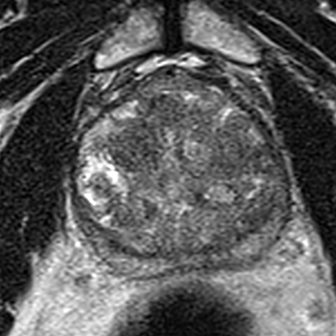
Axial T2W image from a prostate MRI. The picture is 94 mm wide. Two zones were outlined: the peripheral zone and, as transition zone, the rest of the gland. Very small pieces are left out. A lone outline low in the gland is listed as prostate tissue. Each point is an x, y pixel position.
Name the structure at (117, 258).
The peripheral zone (PZ).
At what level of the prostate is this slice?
Mid-gland.
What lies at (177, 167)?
The transition zone (TZ).